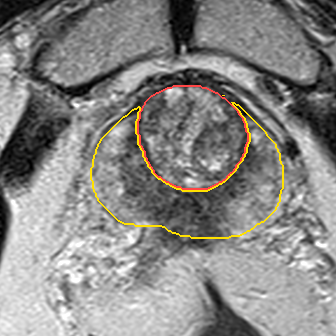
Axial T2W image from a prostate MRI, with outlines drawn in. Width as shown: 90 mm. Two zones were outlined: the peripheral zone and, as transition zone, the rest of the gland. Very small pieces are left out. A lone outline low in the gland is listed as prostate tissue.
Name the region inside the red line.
The transition zone.
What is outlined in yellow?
The peripheral zone.
The slice passes through the prostate at the mid-gland. On this slice the prostate is 52 mm wide and 41 mm front to back.